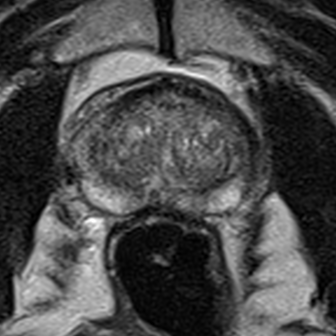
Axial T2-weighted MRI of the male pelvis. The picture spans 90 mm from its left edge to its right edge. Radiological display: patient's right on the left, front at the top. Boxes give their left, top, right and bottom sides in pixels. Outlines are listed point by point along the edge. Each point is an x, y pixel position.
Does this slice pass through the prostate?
Yes.
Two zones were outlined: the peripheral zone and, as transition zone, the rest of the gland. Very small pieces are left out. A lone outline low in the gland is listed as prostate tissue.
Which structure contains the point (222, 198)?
The peripheral zone.
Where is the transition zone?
Box left=94, top=89, right=239, bottom=187.
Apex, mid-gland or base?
Mid-gland.